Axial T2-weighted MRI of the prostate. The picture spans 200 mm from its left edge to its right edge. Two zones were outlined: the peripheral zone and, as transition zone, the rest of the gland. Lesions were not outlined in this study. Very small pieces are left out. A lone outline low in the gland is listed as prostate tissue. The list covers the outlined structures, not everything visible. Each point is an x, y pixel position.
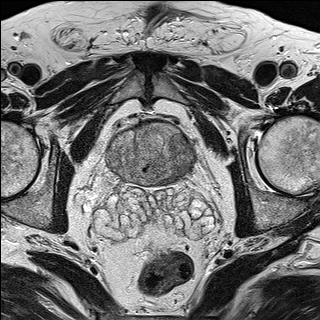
The transition zone (TZ) is at (155, 154).